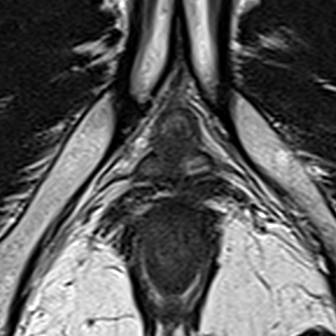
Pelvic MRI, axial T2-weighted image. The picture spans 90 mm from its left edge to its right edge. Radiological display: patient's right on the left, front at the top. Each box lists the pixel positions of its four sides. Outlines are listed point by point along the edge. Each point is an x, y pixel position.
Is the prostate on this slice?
This slice does not pass through the prostate. The slice lies below the apex of the gland.